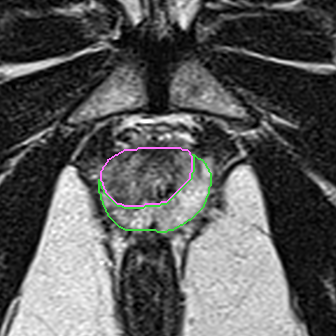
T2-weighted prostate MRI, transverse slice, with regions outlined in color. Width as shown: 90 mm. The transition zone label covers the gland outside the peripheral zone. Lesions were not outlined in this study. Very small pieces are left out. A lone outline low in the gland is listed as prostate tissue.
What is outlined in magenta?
The transition zone.
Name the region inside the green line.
The peripheral zone (PZ).
The slice passes through the prostate at the apex. The peripheral zone has higher T2 signal than the transition zone.